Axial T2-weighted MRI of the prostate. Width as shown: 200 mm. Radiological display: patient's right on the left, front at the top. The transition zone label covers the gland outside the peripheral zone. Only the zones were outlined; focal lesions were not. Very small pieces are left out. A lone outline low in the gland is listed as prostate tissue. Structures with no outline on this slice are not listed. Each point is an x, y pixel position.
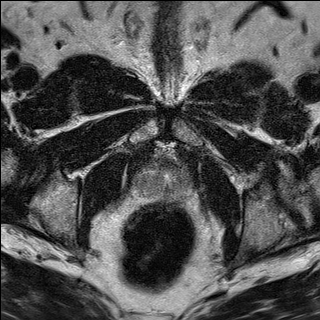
Findings: This slice is at the apex. Position of the outlined prostate tissue: (168, 180).